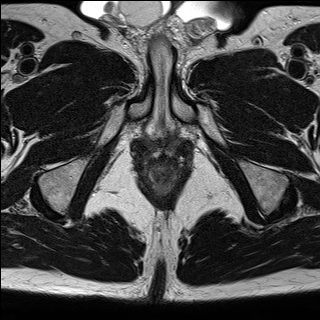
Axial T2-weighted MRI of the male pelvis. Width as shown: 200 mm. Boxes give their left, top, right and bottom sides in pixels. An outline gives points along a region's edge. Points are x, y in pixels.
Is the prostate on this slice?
The prostate is not on this slice. The slice lies below the apex of the gland.